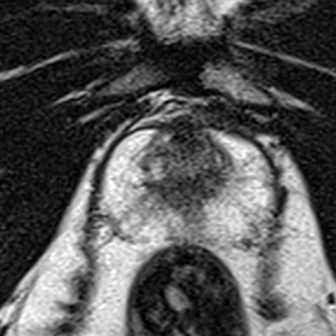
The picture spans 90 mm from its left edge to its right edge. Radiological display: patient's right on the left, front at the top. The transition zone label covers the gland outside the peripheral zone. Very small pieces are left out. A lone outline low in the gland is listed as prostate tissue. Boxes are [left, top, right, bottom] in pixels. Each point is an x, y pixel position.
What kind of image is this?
Prostate MRI, axial T2-weighted image.
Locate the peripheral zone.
Box [101, 129, 281, 241].
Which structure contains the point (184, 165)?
The transition zone.